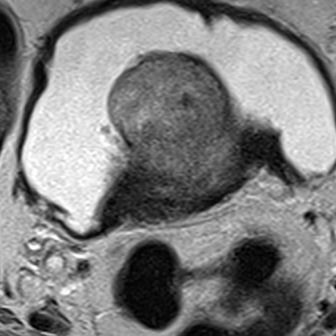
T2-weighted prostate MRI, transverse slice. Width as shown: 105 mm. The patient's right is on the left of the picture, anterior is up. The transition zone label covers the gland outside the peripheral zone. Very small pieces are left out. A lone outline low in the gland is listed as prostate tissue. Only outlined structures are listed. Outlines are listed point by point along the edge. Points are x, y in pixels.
- Level: base.
- The transition zone is at outline (151, 54) (209, 64) (239, 109) (226, 161) (186, 186) (152, 178) (107, 112) (113, 81).